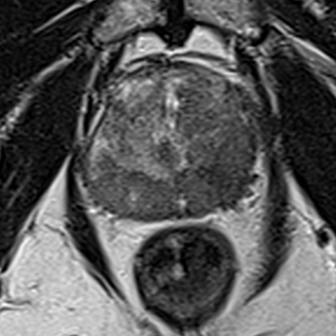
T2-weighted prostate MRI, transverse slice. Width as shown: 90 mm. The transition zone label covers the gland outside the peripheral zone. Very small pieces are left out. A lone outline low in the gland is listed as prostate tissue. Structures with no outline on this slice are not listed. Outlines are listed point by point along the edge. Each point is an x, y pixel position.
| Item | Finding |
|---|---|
| Level | mid-gland |
| Peripheral zone (PZ) | outline (254, 127) (258, 151) (244, 186) (211, 210) (160, 219) (128, 217) (104, 205) (82, 171) (92, 163) (116, 163) (158, 177) (203, 168) (226, 142) |
| Transition zone (TZ) | outline (151, 64) (220, 74) (247, 97) (259, 128) (228, 143) (204, 169) (147, 178) (115, 164) (84, 167) (106, 90) |
| Transition zone share | about 65% of the gland's area |